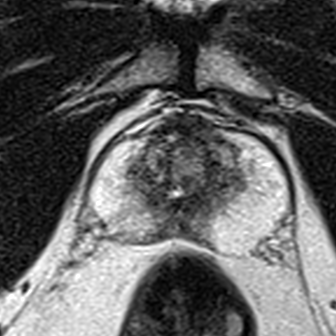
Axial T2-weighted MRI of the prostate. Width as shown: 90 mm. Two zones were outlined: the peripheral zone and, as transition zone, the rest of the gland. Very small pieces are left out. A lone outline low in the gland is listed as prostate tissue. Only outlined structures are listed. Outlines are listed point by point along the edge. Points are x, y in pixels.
The slice passes through the prostate at the mid-gland. Position of the peripheral zone: outline (146, 131) (152, 132) (138, 159) (141, 183) (158, 205) (178, 215) (200, 215) (232, 190) (236, 158) (217, 131) (238, 131) (262, 143) (278, 157) (290, 181) (288, 207) (274, 231) (247, 250) (216, 252) (172, 238) (131, 241) (104, 227) (89, 198) (92, 176) (106, 155). Position of the transition zone: outline (171, 117) (206, 123) (238, 157) (233, 192) (201, 217) (164, 211) (137, 178) (142, 143). The gland measures 54 mm transverse by 36 mm anteroposterior on this slice. The peripheral zone is hyperintense to the transition zone.